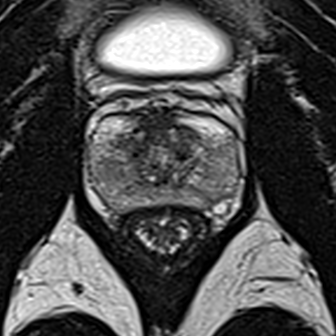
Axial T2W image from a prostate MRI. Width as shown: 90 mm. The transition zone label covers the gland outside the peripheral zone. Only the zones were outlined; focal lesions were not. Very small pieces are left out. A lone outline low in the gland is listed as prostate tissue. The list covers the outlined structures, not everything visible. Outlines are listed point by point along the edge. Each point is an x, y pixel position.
- The peripheral zone is at outline 183,111 210,116 233,134 238,149 236,187 201,207 168,202 128,211 115,209 101,195 89,166 98,128 107,120 130,114 133,127 122,149 124,170 144,188 169,188 186,178 199,160 196,136 178,124.
- Transition zone: outline 159,109 181,111 178,123 196,135 199,161 170,188 143,188 124,171 122,148 131,114.
- The peripheral zone has higher T2 signal than the transition zone.